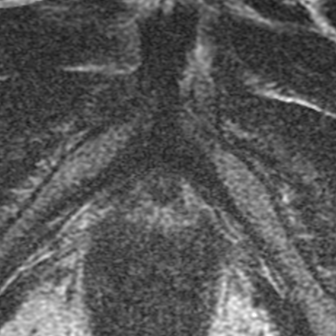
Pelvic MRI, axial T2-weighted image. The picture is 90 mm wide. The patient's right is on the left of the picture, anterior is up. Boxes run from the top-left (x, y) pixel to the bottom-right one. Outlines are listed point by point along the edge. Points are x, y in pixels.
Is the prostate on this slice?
This slice does not pass through the prostate. The slice is inferior to the prostate apex.